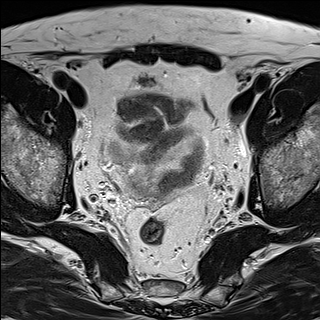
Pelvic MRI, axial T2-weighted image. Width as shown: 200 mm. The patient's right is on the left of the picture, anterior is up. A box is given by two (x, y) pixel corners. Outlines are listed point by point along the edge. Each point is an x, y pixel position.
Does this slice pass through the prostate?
No. The slice is superior to the prostate base.